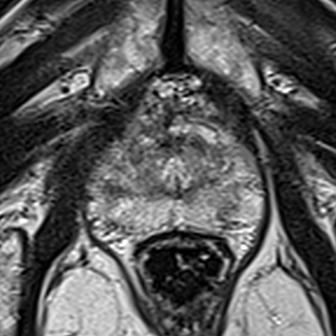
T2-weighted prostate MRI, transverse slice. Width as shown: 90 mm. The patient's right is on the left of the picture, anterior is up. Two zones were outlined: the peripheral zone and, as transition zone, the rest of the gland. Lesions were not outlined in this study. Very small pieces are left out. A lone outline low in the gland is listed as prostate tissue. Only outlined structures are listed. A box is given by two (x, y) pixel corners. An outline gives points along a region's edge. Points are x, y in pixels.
Position of the peripheral zone (PZ): outline (183, 106) (255, 152) (264, 179) (260, 218) (242, 231) (110, 229) (85, 199) (90, 166) (128, 125), leaving out outline (171, 129) (216, 145) (220, 174) (186, 196) (131, 189) (118, 174) (120, 161) (138, 143). The transition zone is at box (119, 130)-(221, 195). The gland measures 48 mm transverse by 34 mm anteroposterior on this slice.